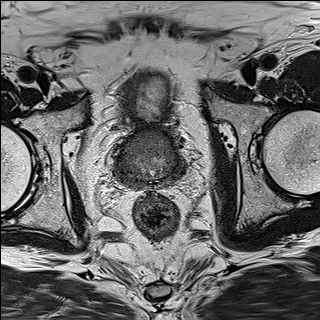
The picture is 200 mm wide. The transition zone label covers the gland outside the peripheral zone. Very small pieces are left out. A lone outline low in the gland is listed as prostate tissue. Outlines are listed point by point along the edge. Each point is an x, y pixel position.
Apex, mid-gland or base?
Mid-gland.
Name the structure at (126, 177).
The peripheral zone (PZ).
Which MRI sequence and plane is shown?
Prostate MRI, axial T2-weighted image.
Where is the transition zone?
Outline 144,128 163,132 180,153 176,168 162,180 138,178 117,160 126,142.